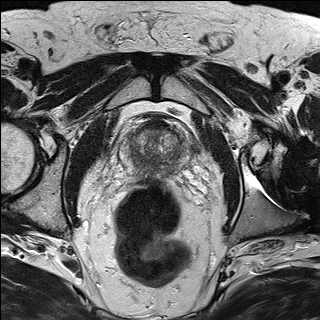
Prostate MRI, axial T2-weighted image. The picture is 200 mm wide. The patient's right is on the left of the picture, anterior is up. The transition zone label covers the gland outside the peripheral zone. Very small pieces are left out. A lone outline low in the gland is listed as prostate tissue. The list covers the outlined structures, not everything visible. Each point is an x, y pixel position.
Position of the peripheral zone: (131, 163). The transition zone is at (152, 143).